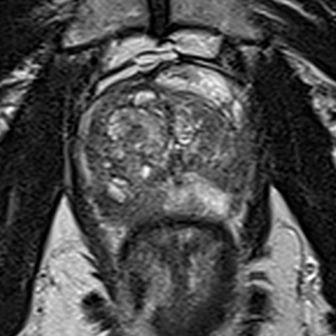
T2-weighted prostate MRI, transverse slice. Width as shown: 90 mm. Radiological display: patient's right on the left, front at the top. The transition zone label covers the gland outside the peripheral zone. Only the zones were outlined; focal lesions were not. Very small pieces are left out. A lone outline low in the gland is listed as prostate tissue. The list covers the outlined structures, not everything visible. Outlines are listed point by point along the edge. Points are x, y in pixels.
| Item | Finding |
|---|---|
| Outlined prostate tissue | outline 131,90 205,97 238,120 253,143 253,182 236,212 122,225 95,207 85,138 98,112 |